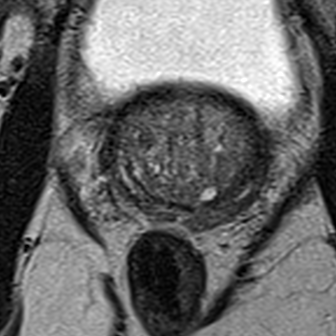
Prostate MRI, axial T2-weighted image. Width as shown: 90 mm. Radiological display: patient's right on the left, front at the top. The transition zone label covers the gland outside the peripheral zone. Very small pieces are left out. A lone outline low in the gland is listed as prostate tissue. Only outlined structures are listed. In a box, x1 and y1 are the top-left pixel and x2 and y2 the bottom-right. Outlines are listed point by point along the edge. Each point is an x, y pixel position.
{"peripheral zone (PZ)": "outline 116,152 127,177 142,195 173,207 200,205 228,191 252,167 253,174 243,198 225,216 217,219 191,219 179,214 153,216 134,209 120,195 115,179", "transition zone": "box x1=115 y1=95 x2=253 y2=207"}